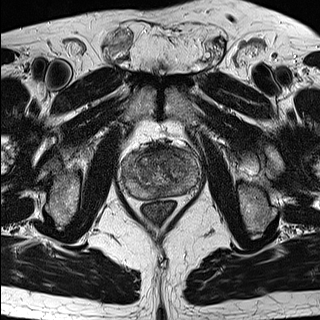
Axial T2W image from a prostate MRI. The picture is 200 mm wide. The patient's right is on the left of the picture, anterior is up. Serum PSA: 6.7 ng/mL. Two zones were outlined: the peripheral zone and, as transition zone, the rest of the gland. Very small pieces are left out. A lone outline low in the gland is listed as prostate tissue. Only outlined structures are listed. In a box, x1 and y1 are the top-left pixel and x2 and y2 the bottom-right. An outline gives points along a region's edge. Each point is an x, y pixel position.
{"level": "mid-gland", "peripheral zone (PZ)": "outline 170,147 187,152 195,160 197,178 193,187 180,195 161,196 152,199 138,199 130,195 122,177 123,163 131,153 140,149 145,148 140,153 135,163 135,176 141,185 145,187 168,187 183,179 186,173 186,166 182,159", "transition zone": "box x1=135 y1=146 x2=186 y2=187", "peripheral zone signal": "hyperintense to the transition zone"}